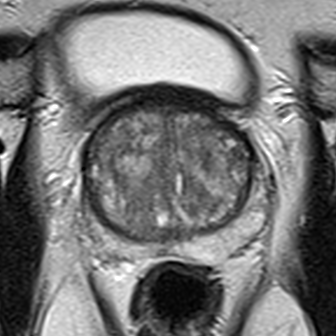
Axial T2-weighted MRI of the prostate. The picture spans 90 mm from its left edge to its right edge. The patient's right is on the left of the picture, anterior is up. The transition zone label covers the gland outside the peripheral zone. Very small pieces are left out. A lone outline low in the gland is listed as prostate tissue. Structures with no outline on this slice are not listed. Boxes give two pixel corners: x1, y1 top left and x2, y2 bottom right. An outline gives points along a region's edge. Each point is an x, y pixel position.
Findings: The slice passes through the prostate at the mid-gland. Position of the peripheral zone (PZ): outline 250,150 263,168 266,217 249,244 224,258 192,261 171,254 146,259 108,256 91,230 84,190 105,225 135,240 175,240 213,228 238,208 247,192. Position of the transition zone: box x1=84 y1=100 x2=251 y2=240. On this slice the prostate is 49 mm wide and 43 mm front to back. About 75% of the gland's area here is transition zone. The peripheral zone is hyperintense to the transition zone.